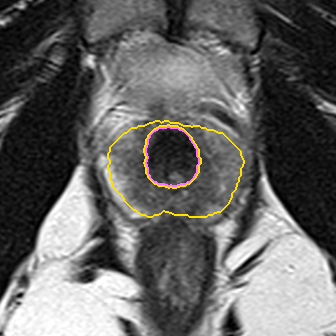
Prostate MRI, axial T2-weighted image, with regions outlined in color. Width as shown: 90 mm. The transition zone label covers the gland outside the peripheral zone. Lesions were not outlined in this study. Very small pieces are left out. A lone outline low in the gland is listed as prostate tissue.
{"yellow": "peripheral zone", "magenta": "transition zone (TZ)"}